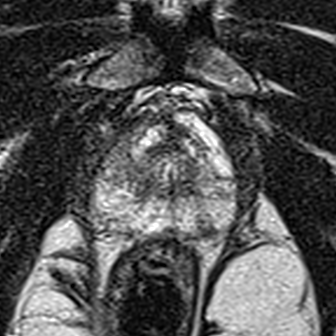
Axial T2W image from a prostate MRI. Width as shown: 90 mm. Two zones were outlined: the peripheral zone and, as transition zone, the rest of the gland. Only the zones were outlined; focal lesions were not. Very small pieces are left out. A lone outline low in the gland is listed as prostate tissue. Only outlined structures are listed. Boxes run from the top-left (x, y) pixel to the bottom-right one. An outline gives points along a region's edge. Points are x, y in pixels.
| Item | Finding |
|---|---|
| Level | apex |
| Peripheral zone | outline 180,110 199,114 225,146 238,197 229,221 217,230 177,237 132,235 94,223 96,172 102,165 142,195 171,198 194,182 199,148 176,122 172,112 |
| Transition zone (TZ) | box (104, 114) to (199, 198) |
| Gland size | 39 x 34 mm (transverse x anteroposterior) |
| Peripheral zone signal | hyperintense to the transition zone |